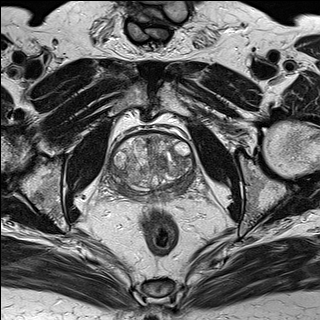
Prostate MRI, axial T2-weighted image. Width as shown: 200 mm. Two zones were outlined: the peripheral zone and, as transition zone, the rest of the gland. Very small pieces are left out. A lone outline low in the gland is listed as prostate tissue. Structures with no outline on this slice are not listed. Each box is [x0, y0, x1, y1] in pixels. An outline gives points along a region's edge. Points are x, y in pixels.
- Level: mid-gland.
- Peripheral zone (PZ): outline 110,168 116,178 123,185 128,188 140,191 154,191 172,186 179,182 189,172 192,168 192,178 186,191 176,197 165,201 148,201 135,196 125,194 116,189 110,178.
- Position of the transition zone (TZ): box [111, 133, 192, 191].
- The transition zone makes up about 80% of the gland's cross-section.